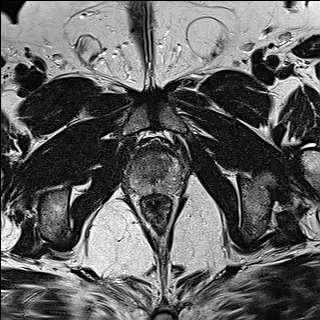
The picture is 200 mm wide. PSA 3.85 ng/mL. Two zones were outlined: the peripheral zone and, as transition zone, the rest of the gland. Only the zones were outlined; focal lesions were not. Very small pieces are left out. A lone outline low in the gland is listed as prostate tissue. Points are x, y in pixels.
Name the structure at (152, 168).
The transition zone (TZ).
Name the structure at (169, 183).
The peripheral zone (PZ).
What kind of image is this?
T2-weighted prostate MRI, transverse slice.